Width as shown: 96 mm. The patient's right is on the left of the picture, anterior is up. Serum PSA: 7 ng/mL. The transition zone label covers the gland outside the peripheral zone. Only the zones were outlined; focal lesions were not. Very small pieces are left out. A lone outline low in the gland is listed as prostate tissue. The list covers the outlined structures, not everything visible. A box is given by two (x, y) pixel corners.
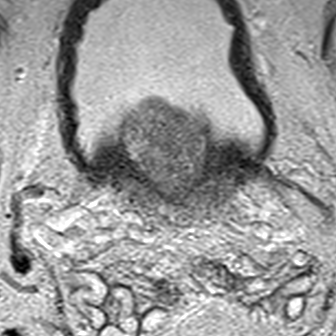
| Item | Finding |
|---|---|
| Study | T2-weighted prostate MRI, transverse slice |
| Level | base |
| Transition zone (TZ) | box (125, 98)-(204, 188) |